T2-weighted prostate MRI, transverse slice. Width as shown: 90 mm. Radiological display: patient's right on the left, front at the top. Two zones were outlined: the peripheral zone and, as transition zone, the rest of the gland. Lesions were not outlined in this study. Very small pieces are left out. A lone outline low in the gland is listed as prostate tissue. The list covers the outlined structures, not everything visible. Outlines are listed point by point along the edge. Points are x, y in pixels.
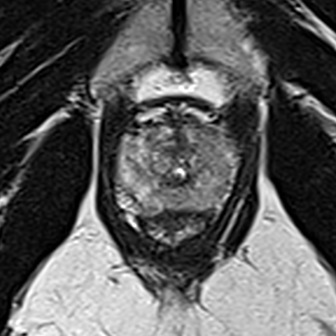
Level: apex. The peripheral zone (PZ) is at outline (139, 137) (153, 139) (135, 149) (140, 174) (148, 182) (169, 189) (197, 187) (206, 182) (217, 166) (217, 154) (213, 146) (217, 146) (226, 160) (226, 184) (217, 200) (203, 210) (183, 213) (169, 213) (142, 203) (129, 190) (123, 177) (124, 157) (131, 143). The transition zone (TZ) is at outline (164, 125) (199, 130) (214, 142) (218, 167) (207, 183) (168, 190) (139, 175) (134, 148) (152, 139) (144, 134). On this slice the prostate is 28 mm wide and 23 mm front to back. The transition zone makes up about 60% of the gland's cross-section.